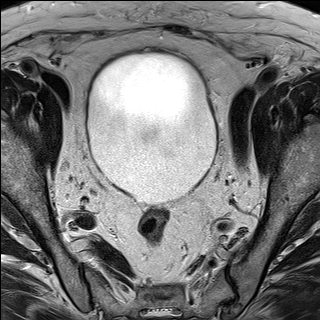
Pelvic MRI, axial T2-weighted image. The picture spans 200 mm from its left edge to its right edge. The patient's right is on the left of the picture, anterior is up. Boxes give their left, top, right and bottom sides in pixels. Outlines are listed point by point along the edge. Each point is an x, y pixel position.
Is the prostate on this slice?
The prostate is not on this slice. The slice lies above the base of the gland.